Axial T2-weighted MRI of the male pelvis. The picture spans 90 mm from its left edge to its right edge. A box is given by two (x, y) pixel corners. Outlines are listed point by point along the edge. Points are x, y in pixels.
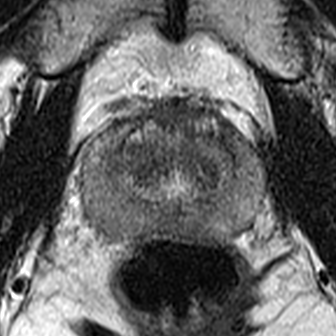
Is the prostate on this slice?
Yes.
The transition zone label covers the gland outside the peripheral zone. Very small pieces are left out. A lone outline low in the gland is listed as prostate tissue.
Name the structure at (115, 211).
The peripheral zone (PZ).
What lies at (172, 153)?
The transition zone.
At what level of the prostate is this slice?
Mid-gland.